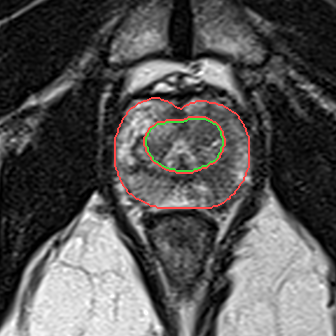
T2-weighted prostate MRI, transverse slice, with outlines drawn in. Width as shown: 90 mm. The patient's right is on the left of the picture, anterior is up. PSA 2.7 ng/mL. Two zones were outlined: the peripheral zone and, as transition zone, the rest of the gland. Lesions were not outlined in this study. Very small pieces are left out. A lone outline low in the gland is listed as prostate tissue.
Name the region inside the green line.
The transition zone (TZ).
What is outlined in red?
The peripheral zone.
The gland measures 36 mm transverse by 30 mm anteroposterior on this slice. About 25% of the gland's area here is transition zone.